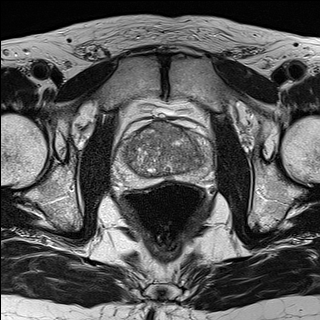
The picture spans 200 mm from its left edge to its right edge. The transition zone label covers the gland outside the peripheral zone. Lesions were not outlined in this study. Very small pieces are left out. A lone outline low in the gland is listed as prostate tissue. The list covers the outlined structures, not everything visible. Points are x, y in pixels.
- T2-weighted prostate MRI, transverse slice.
- The slice passes through the prostate at the mid-gland.
- Peripheral zone (PZ): (133, 180).
- Position of the transition zone: (161, 149).